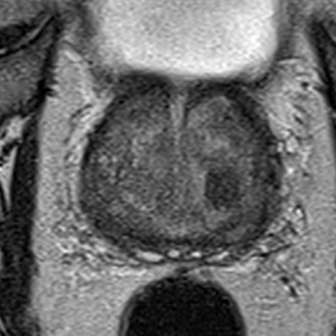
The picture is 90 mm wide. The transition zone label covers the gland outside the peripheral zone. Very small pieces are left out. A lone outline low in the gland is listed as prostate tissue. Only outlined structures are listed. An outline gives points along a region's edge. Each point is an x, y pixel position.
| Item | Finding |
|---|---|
| Study | Axial T2-weighted MRI of the prostate |
| Transition zone (TZ) | outline (158, 90) (222, 93) (259, 125) (268, 198) (249, 232) (228, 242) (120, 239) (94, 220) (84, 198) (89, 148) (128, 102) |